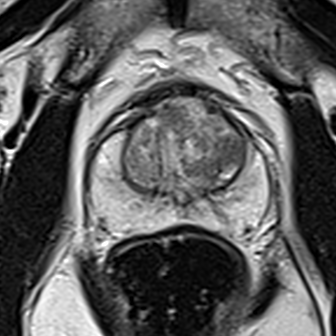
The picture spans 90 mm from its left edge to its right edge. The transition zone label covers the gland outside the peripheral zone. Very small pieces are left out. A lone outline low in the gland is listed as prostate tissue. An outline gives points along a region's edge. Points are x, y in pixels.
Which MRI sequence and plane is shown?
Axial T2-weighted MRI of the prostate.
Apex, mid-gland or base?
Mid-gland.
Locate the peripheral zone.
Outline 128,125 125,169 132,183 147,196 175,203 188,203 223,189 243,165 247,136 267,178 260,216 250,226 229,233 193,222 147,233 118,233 108,228 92,200 92,166 108,138.
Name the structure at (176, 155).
The transition zone.